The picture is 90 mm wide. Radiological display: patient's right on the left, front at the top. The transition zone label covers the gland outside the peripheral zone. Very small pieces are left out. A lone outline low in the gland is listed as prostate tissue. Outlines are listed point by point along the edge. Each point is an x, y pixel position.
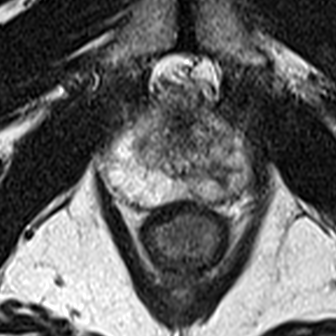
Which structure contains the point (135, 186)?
The peripheral zone (PZ).
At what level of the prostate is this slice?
Apex.
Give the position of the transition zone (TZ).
Outline (166, 113) (206, 113) (235, 132) (228, 159) (215, 174) (177, 181) (139, 166) (137, 142).
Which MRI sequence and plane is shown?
Axial T2-weighted MRI of the prostate.